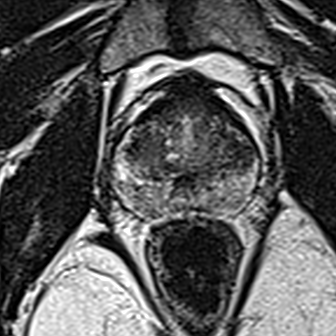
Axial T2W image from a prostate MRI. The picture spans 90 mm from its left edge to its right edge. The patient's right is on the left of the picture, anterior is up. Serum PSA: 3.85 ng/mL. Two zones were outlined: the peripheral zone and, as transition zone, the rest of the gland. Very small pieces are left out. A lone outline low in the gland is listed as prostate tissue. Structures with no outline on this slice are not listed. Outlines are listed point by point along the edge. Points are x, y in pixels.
Findings: Peripheral zone (PZ): outline (131, 129) (124, 165) (138, 180) (149, 184) (194, 187) (244, 170) (259, 157) (260, 171) (248, 202) (232, 215) (211, 210) (178, 210) (155, 217) (141, 212) (115, 184) (113, 172) (117, 144). The transition zone is at outline (181, 103) (235, 123) (259, 158) (195, 188) (137, 181) (122, 166) (131, 127). The gland measures 39 mm transverse by 30 mm anteroposterior on this slice. The peripheral zone is hyperintense to the transition zone.